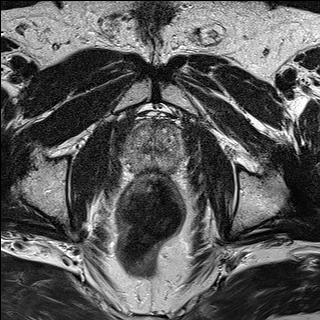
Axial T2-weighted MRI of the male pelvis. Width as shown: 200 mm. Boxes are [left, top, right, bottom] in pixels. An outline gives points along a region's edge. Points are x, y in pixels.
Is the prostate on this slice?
Yes.
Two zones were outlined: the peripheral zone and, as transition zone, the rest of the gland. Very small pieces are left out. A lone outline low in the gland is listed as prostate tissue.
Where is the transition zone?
Box [129, 122, 178, 159].
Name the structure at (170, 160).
The peripheral zone.